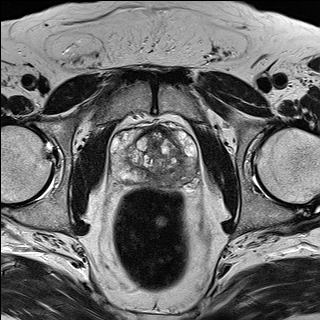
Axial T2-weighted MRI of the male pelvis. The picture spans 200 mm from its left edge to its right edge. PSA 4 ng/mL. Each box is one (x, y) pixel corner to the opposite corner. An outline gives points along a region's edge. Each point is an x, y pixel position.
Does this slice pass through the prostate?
Yes.
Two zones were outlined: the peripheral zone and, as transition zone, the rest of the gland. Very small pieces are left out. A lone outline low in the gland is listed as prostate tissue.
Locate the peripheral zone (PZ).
Outline 144,128 148,129 127,149 127,160 153,175 171,171 182,162 183,157 179,147 169,139 169,133 171,129 184,130 191,136 198,150 198,170 191,181 180,187 166,187 142,181 125,185 114,178 110,172 110,148 113,139 122,130.
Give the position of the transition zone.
Outline 149,127 171,129 169,138 179,146 183,156 182,163 172,171 152,175 127,161 127,148.